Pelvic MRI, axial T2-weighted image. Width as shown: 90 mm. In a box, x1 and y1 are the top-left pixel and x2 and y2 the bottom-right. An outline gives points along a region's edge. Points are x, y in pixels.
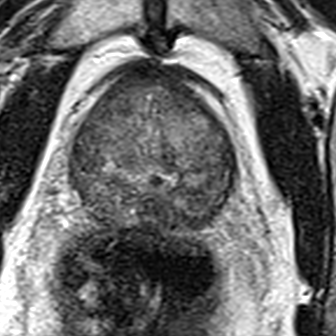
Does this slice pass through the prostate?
Yes.
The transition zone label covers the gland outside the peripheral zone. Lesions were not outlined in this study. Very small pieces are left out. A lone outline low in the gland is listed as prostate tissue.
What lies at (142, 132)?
The transition zone.
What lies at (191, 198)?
The peripheral zone.